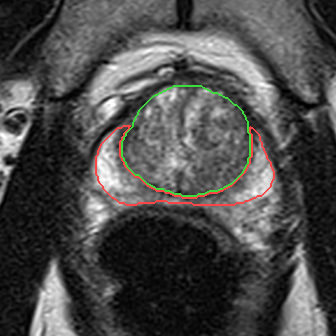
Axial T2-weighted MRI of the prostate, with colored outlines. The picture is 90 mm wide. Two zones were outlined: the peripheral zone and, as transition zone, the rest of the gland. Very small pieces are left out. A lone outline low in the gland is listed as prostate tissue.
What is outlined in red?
The peripheral zone.
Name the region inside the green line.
The transition zone (TZ).
The gland measures 48 mm transverse by 33 mm anteroposterior on this slice. About 70% of the gland's area here is transition zone. The peripheral zone is hyperintense to the transition zone.